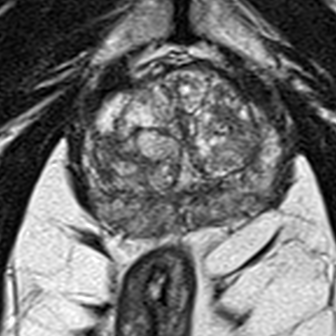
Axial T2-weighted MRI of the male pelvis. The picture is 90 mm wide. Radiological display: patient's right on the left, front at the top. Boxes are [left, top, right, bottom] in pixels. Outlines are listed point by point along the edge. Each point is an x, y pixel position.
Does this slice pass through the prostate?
Yes.
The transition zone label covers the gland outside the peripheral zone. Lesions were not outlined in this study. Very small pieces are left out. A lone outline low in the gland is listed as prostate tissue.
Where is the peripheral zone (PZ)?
(183, 212).
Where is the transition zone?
(187, 130).
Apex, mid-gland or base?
Mid-gland.